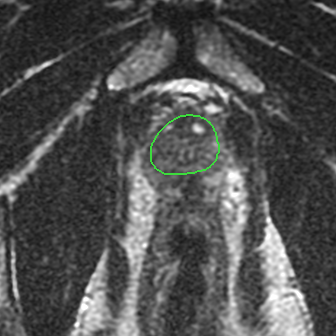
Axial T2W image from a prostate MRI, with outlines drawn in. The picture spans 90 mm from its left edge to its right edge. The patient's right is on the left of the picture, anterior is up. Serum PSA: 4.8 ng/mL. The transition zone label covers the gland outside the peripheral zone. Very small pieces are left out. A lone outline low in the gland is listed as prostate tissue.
- Green: prostate tissue.
Level: apex.